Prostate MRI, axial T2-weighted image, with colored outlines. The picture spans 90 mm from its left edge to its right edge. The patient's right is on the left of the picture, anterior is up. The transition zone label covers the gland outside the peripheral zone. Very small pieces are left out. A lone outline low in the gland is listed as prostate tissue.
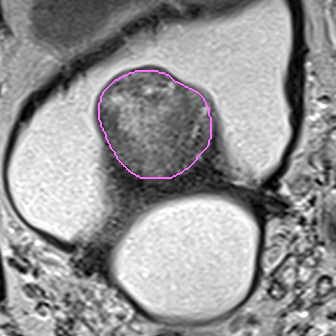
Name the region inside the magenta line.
The transition zone (TZ).
Level: base.